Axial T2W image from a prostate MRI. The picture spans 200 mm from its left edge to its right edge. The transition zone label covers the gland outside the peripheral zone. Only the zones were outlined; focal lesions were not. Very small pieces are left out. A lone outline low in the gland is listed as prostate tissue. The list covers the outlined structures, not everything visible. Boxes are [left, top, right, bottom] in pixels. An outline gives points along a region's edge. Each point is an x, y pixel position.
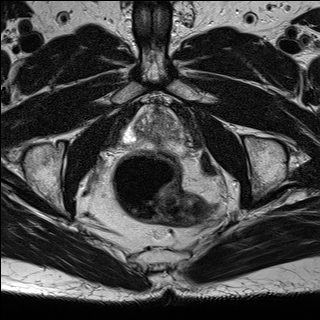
Findings: Position of the peripheral zone: outline 148,105 153,105 152,109 136,123 134,129 135,135 142,139 157,141 167,141 175,139 179,135 179,128 173,118 161,110 161,106 167,107 175,114 184,131 187,149 184,155 173,156 162,151 155,151 149,149 134,149 125,147 123,145 121,140 122,132 130,125 140,110. Position of the transition zone: box [134, 105, 179, 141]. On this slice the prostate is 41 mm wide and 32 mm front to back. The transition zone makes up about 50% of the gland's cross-section. The peripheral zone is hyperintense to the transition zone.